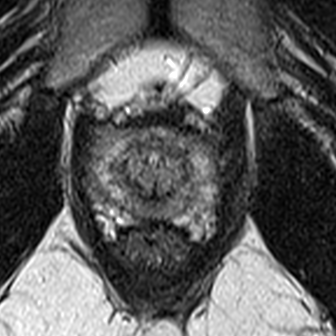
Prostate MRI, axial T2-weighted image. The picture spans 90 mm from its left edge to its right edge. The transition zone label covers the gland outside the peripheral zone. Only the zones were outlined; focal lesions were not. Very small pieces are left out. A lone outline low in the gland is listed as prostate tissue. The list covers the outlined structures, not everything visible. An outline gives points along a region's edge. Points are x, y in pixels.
- The slice passes through the prostate at the apex.
- The peripheral zone is at outline 131,127 131,145 122,159 122,170 127,182 145,195 165,197 174,193 187,175 185,156 193,146 199,149 204,179 194,201 182,213 161,221 139,216 120,204 97,181 94,173 97,153 118,132.
- Transition zone (TZ): outline 135,126 161,126 195,144 186,157 186,182 172,196 151,198 126,183 121,158.
- The gland measures 29 mm transverse by 25 mm anteroposterior on this slice.